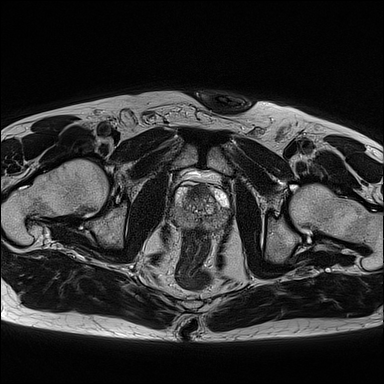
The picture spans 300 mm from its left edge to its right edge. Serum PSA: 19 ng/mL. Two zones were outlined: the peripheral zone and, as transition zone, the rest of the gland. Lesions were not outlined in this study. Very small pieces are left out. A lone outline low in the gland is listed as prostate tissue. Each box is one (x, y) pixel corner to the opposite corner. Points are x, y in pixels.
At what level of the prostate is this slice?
Mid-gland.
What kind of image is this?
Axial T2W image from a prostate MRI.
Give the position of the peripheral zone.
Box (173, 186) to (230, 230).
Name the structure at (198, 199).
The transition zone.